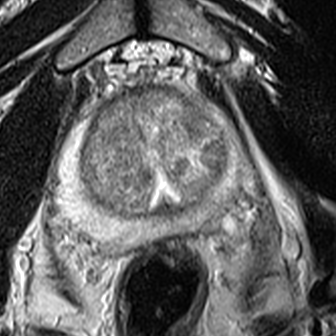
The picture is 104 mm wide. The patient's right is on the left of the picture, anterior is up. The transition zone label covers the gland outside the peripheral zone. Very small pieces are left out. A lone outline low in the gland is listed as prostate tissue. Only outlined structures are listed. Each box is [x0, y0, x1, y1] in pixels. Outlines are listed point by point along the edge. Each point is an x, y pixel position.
Prostate MRI, axial T2-weighted image. Position of the peripheral zone: outline 203,97 222,107 235,126 241,158 237,186 215,214 183,236 142,244 110,246 74,226 60,206 58,166 70,132 91,110 96,116 84,147 82,170 92,199 115,214 147,216 179,206 221,170 221,135. Position of the transition zone: box [82, 87, 221, 216].